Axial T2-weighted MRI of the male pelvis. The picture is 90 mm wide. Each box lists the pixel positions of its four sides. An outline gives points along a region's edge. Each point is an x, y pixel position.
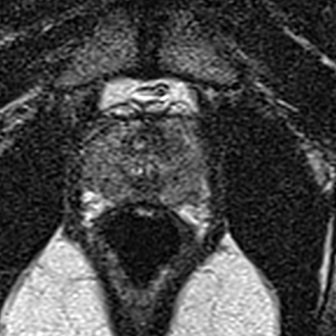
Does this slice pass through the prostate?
Yes.
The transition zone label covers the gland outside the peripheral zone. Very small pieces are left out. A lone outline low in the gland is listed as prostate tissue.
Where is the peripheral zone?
Outline (126, 117) (141, 117) (143, 120) (140, 129) (123, 141) (117, 154) (117, 164) (122, 176) (143, 192) (151, 192) (160, 187) (178, 165) (178, 149) (173, 139) (160, 131) (160, 118) (177, 117) (192, 127) (199, 139) (204, 163) (204, 172) (192, 196) (175, 204) (153, 204) (138, 200) (113, 201) (92, 194) (87, 189) (80, 168) (80, 149) (88, 145) (104, 127).
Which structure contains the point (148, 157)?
The transition zone.